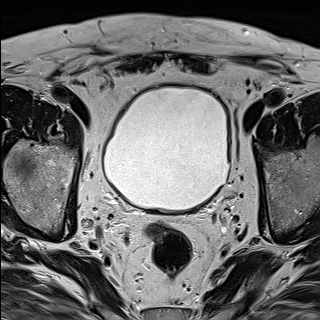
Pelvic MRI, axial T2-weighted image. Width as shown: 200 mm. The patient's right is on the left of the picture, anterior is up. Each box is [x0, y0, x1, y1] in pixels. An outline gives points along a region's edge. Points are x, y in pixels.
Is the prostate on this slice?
No. The slice lies above the base of the gland.